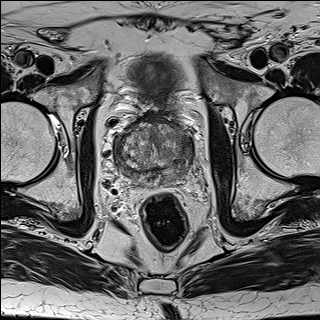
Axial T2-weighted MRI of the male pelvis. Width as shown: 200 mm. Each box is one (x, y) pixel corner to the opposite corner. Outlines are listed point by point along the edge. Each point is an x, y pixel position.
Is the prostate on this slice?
Yes.
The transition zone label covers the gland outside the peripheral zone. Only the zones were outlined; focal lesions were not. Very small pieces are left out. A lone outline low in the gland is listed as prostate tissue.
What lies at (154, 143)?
The transition zone.
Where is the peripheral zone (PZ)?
(161, 177).